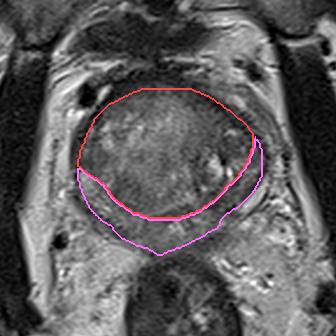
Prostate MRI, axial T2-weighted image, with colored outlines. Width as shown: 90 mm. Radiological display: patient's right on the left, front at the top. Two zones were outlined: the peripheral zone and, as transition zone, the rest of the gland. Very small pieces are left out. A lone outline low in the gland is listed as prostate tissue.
- Magenta: the peripheral zone.
- The red line outlines the transition zone.
This slice is at the mid-gland. About 75% of the gland's area here is transition zone.